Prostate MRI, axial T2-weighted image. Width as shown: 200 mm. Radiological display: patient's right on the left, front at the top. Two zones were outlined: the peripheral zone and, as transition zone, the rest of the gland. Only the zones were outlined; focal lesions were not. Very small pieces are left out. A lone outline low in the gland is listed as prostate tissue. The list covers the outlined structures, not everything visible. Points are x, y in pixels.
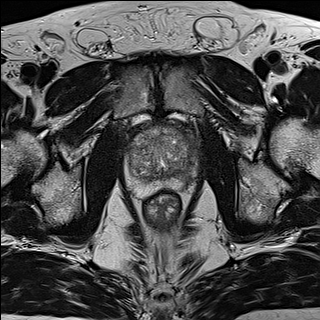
- Peripheral zone: (141, 186).
- Transition zone: (158, 151).
- On this slice the prostate is 45 mm wide and 45 mm front to back.